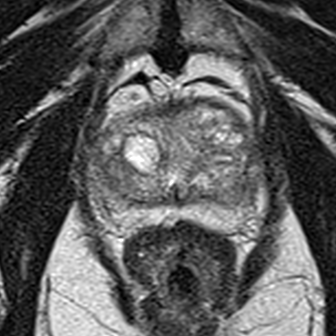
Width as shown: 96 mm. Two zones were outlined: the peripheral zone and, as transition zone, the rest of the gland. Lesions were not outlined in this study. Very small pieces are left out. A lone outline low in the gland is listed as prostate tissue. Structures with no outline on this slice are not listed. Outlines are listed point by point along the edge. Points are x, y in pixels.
- Axial T2-weighted MRI of the prostate.
- Peripheral zone (PZ): outline 90,154 101,176 111,186 135,203 156,208 207,201 220,194 235,192 247,185 264,165 268,172 268,190 261,209 247,223 228,230 202,227 183,219 168,219 140,227 125,225 107,218 94,205 85,181.
- Position of the transition zone (TZ): outline 182,98 238,115 267,163 249,186 208,203 134,205 100,178 90,149 127,112.
- The gland measures 52 mm transverse by 37 mm anteroposterior on this slice.